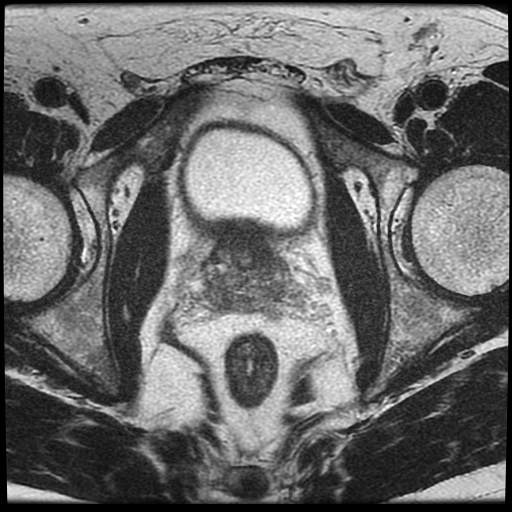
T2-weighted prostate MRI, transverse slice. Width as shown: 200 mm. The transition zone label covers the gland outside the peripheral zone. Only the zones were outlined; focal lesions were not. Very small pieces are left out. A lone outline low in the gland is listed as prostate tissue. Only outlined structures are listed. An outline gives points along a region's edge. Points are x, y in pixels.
Findings: Level: base. Position of the transition zone: outline (234, 223) (257, 227) (286, 266) (287, 292) (272, 311) (223, 311) (203, 285) (203, 256).